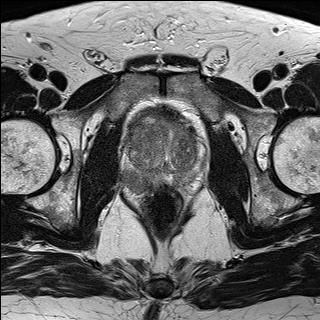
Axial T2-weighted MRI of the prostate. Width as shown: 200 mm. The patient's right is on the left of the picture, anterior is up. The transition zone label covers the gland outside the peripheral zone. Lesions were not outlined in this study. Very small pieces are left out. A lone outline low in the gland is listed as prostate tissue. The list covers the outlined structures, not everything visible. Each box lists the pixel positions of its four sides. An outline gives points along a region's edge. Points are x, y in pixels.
{"peripheral zone (PZ)": "outline (198, 139) (204, 145) (205, 163) (197, 177) (189, 183) (178, 187) (142, 192) (129, 187) (123, 181) (121, 164) (128, 143) (130, 156) (139, 167) (150, 171) (171, 172) (180, 171) (193, 162) (197, 152)", "transition zone": "box left=128, top=107, right=197, bottom=172", "transition zone share": "about 65% of the gland's area"}